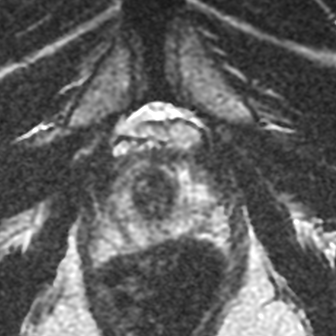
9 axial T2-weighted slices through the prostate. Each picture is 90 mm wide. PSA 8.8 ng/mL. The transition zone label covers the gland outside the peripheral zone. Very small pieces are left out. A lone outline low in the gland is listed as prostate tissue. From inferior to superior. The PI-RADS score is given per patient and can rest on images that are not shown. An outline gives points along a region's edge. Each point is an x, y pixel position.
Picture 1, apex. Position of the peripheral zone (PZ): outline 158,150 208,175 220,194 215,221 151,250 120,251 98,237 101,200 130,161, leaving out outline 153,168 167,178 174,190 167,213 158,223 143,216 136,205 138,184.
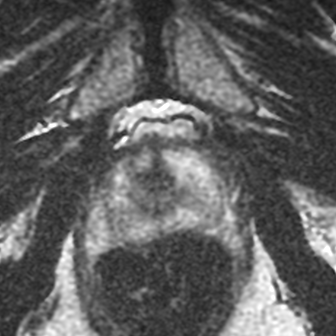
Picture 2, apex. Peripheral zone (PZ): outline 138,146 149,147 155,161 132,186 136,204 162,216 179,200 180,190 167,176 161,153 163,146 172,146 195,153 215,172 224,193 224,218 132,248 97,243 88,223 94,194 107,170.
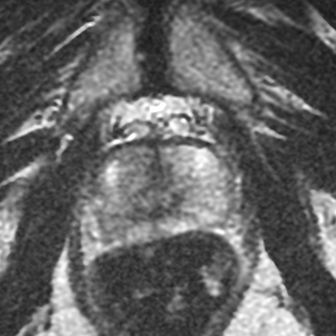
Picture 3, mid-gland. Peripheral zone (PZ): outline 159,140 191,141 220,155 236,184 231,210 217,224 187,232 132,239 94,233 84,218 84,193 97,162 116,143 144,141 156,151 135,185 139,201 168,208 180,199 185,186 158,155.
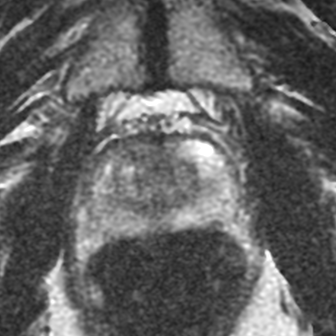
Picture 4, mid-gland. Peripheral zone (PZ): outline 186,134 204,136 220,146 233,164 239,187 235,218 215,226 156,235 87,237 81,209 91,165 121,141 142,144 142,150 116,167 112,187 119,198 145,210 172,210 192,200 198,182 196,170 174,154.
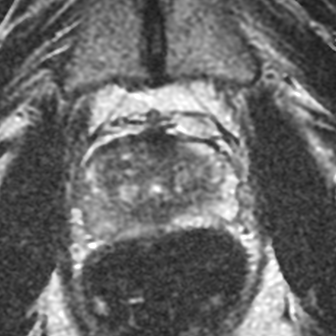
Picture 5, mid-gland. The peripheral zone (PZ) is at outline 176,140 203,144 228,160 240,182 235,218 226,224 187,227 135,239 106,240 94,233 85,211 85,175 101,155 110,200 122,210 160,220 189,210 209,194 214,175 208,164.
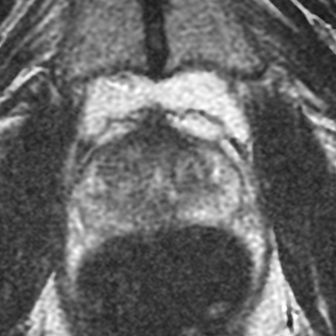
Picture 6, mid-gland. The peripheral zone (PZ) is at outline 191,139 226,155 240,169 243,201 234,217 119,233 100,230 84,220 80,182 83,167 98,153 106,185 131,210 166,210 195,201 206,189 206,177 189,153.
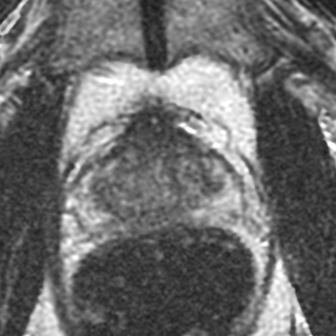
Picture 7, base. Peripheral zone (PZ): outline 187,134 230,165 240,179 241,207 233,220 218,226 128,236 92,235 80,226 74,210 75,183 85,164 101,152 107,158 97,182 97,195 104,204 129,216 167,216 210,194 218,179.
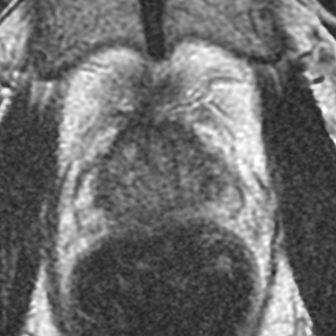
Picture 8, base. The peripheral zone (PZ) is at outline 208,149 231,169 236,184 233,202 224,214 209,220 149,229 133,235 88,236 84,233 78,214 78,196 84,179 94,170 96,196 102,205 123,213 167,216 203,200 214,188 214,171.
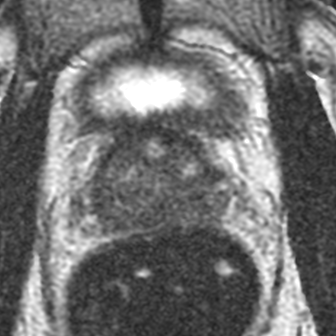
Picture 9, base. Position of the transition zone (TZ): outline 140,127 189,136 224,173 228,192 211,223 112,230 96,218 99,168.
Largest cross-section: about 45 x 29 mm (transverse x anteroposterior). About 45% of the outlined gland is transition zone. Assessment category: PI-RADS 3 (equivocal for clinically significant cancer).